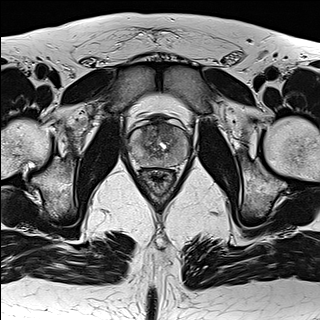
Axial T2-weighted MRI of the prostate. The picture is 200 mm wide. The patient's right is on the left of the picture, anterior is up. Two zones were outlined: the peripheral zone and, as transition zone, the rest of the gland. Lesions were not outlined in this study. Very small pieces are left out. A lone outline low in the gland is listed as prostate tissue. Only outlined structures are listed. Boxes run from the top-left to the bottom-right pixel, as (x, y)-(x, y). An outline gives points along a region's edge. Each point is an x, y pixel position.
{"level": "mid-gland", "peripheral zone (PZ)": "outline (139, 128) (143, 132) (144, 147) (154, 156) (167, 154) (175, 142) (175, 130) (183, 131) (189, 142) (187, 156) (182, 161) (171, 165) (148, 164) (138, 160) (132, 153) (129, 145) (132, 132)", "transition zone (TZ)": "box (140, 124)-(176, 156)", "gland size": "38 x 26 mm (transverse x anteroposterior)", "peripheral zone signal": "hyperintense to the transition zone"}